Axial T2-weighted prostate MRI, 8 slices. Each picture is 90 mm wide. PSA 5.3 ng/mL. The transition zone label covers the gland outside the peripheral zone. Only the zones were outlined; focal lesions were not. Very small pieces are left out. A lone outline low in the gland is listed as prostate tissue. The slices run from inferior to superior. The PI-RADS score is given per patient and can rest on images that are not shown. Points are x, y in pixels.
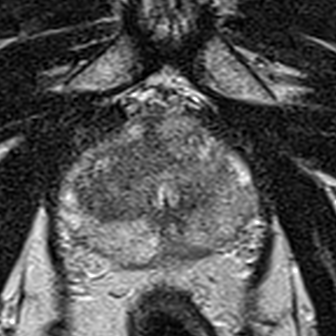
Picture 1, apex. The peripheral zone is at (192, 231).
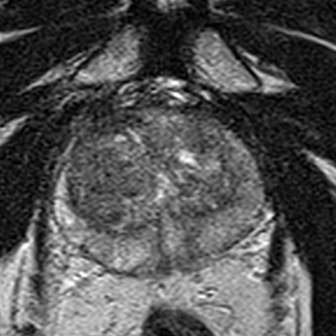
Picture 2, mid-gland. Peripheral zone: (176, 244).
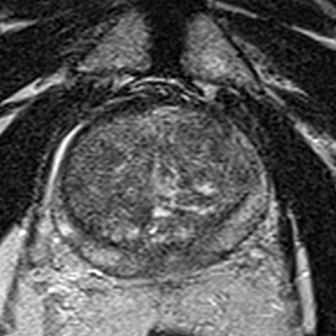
Picture 3, mid-gland. The peripheral zone is at (143, 262).
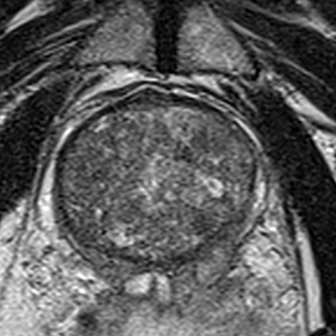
Picture 4, mid-gland. The peripheral zone is at (200, 258).
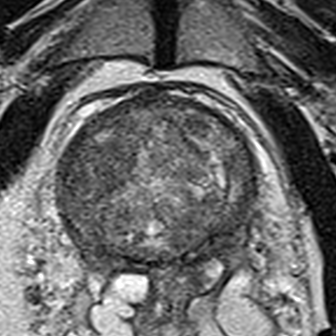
Picture 5. Transition zone (TZ): (157, 179).
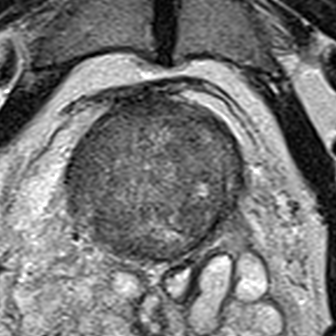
Picture 6. The transition zone (TZ) is at (156, 176).
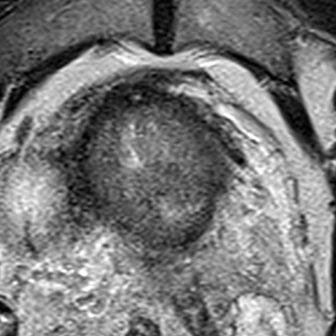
Picture 7, base. The transition zone (TZ) is at (157, 165).
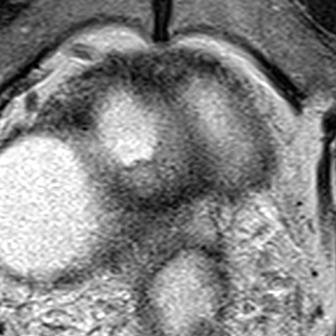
Picture 8, base. Transition zone (TZ): (159, 171).
Largest cross-section: about 58 x 46 mm (transverse x anteroposterior). The transition zone accounts for about 85% of the outlined gland volume. PI-RADS category: 3, equivocal for clinically significant cancer.